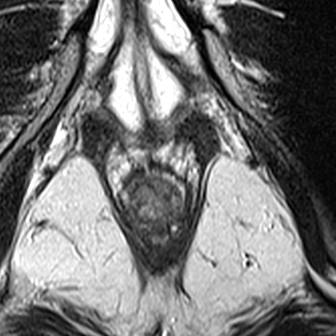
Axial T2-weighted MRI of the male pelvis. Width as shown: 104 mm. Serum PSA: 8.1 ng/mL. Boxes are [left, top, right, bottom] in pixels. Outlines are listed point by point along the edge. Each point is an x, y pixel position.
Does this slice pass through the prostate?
This slice does not pass through the prostate. The slice lies below the apex of the gland.